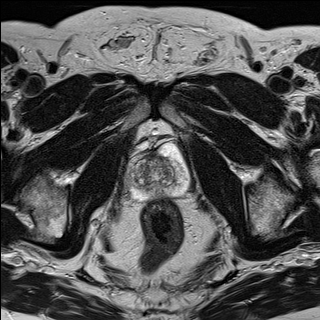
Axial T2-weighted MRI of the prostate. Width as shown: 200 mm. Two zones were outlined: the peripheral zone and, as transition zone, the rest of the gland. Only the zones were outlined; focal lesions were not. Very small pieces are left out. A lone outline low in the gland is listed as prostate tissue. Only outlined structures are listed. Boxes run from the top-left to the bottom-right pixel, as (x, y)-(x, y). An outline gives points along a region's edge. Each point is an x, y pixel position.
- Level: mid-gland.
- Position of the peripheral zone (PZ): outline (169, 143) (175, 146) (186, 164) (190, 176) (188, 189) (177, 197) (164, 196) (147, 202) (135, 202) (130, 198) (125, 189) (126, 166) (134, 159) (143, 155) (148, 155) (141, 160) (134, 168) (133, 175) (136, 182) (141, 187) (148, 189) (161, 189) (169, 187) (174, 179) (174, 169) (167, 158) (157, 155) (157, 148).
- Transition zone (TZ): box (133, 153)-(175, 189).
- The gland measures 41 mm transverse by 37 mm anteroposterior on this slice.
- The peripheral zone is hyperintense to the transition zone.